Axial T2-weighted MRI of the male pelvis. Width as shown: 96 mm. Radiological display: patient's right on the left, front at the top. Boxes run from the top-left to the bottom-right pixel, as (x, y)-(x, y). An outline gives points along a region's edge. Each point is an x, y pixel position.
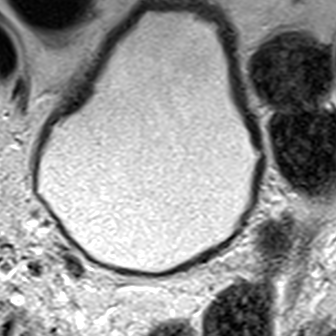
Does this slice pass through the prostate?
No. The slice is superior to the prostate base.